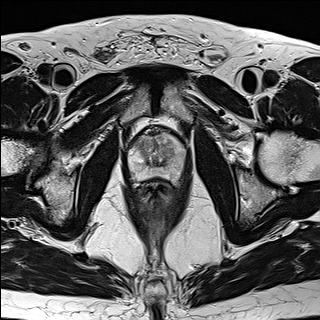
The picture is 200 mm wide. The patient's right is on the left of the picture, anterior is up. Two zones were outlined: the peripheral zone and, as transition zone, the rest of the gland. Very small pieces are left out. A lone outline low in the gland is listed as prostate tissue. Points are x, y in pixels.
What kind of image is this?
Prostate MRI, axial T2-weighted image.
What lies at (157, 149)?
The transition zone (TZ).
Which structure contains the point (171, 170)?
The peripheral zone.